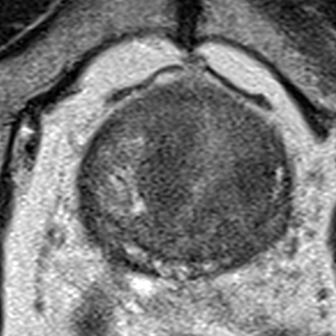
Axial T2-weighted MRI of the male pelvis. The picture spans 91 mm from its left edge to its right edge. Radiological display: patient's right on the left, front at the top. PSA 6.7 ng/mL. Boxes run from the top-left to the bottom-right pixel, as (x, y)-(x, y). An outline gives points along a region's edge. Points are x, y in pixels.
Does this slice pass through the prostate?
Yes.
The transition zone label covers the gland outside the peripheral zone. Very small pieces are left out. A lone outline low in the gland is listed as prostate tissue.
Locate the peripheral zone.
Outline (81, 205) (97, 211) (123, 234) (174, 260) (199, 253) (232, 251) (259, 234) (274, 214) (286, 208) (287, 212) (278, 232) (260, 248) (205, 271) (171, 274) (143, 267) (108, 248) (92, 230).
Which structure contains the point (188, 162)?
The transition zone (TZ).